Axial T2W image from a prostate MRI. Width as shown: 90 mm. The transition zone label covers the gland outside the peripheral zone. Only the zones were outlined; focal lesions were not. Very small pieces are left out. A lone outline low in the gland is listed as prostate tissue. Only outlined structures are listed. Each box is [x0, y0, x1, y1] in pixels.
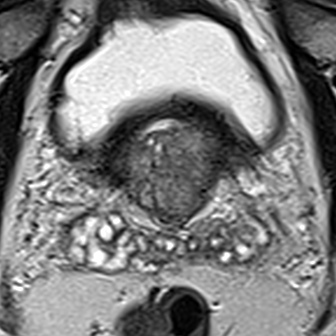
- Level: base.
- Transition zone: box [120, 115, 216, 215].